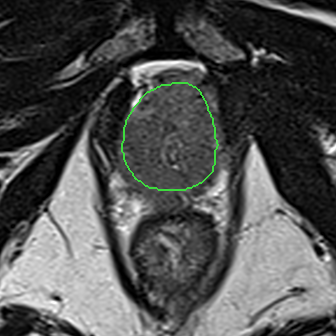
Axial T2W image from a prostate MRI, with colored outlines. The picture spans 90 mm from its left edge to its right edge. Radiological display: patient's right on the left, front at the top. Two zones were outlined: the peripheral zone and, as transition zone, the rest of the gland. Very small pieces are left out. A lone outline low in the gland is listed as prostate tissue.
Outlines: The green line outlines prostate tissue.
This slice is at the apex.